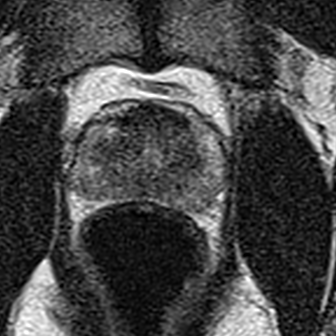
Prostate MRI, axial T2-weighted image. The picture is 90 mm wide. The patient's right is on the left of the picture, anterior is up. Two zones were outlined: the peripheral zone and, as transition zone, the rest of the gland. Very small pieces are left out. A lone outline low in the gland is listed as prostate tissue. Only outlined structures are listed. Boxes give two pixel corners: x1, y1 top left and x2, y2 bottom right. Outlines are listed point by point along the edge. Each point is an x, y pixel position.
Level: mid-gland. Position of the peripheral zone (PZ): outline 188,113 206,123 227,160 227,175 203,208 183,208 154,197 88,199 71,182 76,143 90,129 110,120 113,132 101,150 101,162 114,178 131,187 176,185 194,165. Position of the transition zone (TZ): box x1=101 y1=108 x2=194 y2=187. On this slice the prostate is 42 mm wide and 27 mm front to back. The transition zone makes up about 50% of the gland's cross-section. The peripheral zone is hyperintense to the transition zone.